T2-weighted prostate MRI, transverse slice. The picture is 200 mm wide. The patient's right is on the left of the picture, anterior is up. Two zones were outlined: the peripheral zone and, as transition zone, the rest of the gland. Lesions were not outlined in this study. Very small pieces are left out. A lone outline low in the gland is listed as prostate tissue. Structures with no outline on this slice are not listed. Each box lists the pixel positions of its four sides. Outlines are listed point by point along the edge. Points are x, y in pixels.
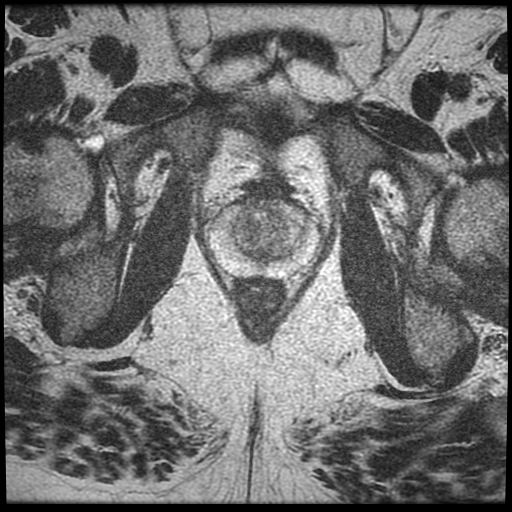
Findings: This slice is at the mid-gland. Peripheral zone (PZ): outline (232, 205) (239, 207) (232, 230) (233, 237) (241, 249) (252, 257) (276, 262) (290, 254) (300, 242) (302, 224) (308, 211) (321, 225) (317, 251) (305, 265) (282, 280) (263, 276) (238, 278) (226, 272) (213, 255) (206, 235) (215, 215). Transition zone: box left=232, top=199, right=310, bottom=262. The peripheral zone has higher T2 signal than the transition zone.